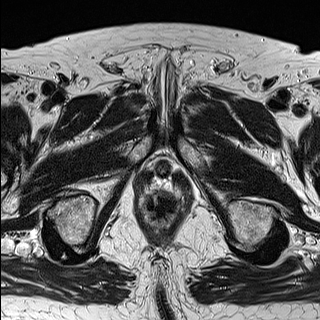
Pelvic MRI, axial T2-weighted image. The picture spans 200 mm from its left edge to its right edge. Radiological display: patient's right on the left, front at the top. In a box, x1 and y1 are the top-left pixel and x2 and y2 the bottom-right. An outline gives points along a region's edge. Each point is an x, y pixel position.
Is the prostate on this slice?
This slice does not pass through the prostate. The slice lies below the apex of the gland.